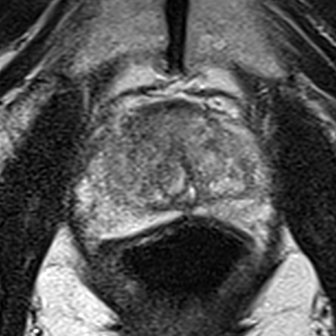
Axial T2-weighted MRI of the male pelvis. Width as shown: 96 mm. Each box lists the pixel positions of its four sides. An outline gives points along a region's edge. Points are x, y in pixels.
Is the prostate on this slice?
Yes.
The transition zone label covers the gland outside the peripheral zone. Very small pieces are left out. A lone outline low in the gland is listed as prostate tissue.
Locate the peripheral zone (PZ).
Outline (142, 108) (151, 108) (128, 123) (115, 147) (117, 176) (124, 188) (135, 198) (170, 209) (187, 209) (225, 198) (240, 185) (242, 166) (236, 145) (224, 130) (200, 110) (213, 110) (227, 117) (249, 139) (253, 150) (251, 189) (229, 204) (181, 215) (142, 213) (118, 202) (111, 202) (102, 195) (95, 181) (93, 161) (100, 143) (104, 143) (133, 112).
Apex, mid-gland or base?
Apex.
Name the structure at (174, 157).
The transition zone.